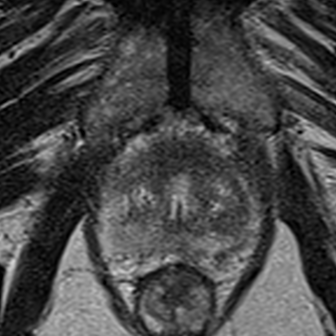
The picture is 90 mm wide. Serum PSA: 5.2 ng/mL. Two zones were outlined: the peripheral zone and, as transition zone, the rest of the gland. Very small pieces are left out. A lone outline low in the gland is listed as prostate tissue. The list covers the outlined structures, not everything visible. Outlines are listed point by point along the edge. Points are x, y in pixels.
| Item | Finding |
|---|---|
| Study | Prostate MRI, axial T2-weighted image |
| Level | apex |
| Peripheral zone (PZ) | outline 112,160 113,183 118,197 127,211 148,227 176,234 199,234 226,224 248,207 246,238 234,252 220,259 197,259 182,251 168,257 145,259 114,255 104,247 97,233 97,192 104,169 |
| Transition zone (TZ) | outline 153,135 192,135 219,147 245,181 248,211 200,236 131,218 112,184 112,159 |
| Gland size | 41 x 33 mm (transverse x anteroposterior) |
| Peripheral zone signal | hyperintense to the transition zone |